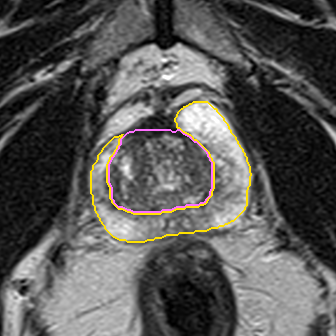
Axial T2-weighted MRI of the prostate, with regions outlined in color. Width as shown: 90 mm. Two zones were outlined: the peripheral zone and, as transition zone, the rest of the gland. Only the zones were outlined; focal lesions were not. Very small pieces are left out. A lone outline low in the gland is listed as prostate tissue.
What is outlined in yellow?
The peripheral zone (PZ).
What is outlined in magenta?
The transition zone (TZ).
This slice is at the mid-gland. About 45% of the gland's area here is transition zone. The peripheral zone is hyperintense to the transition zone.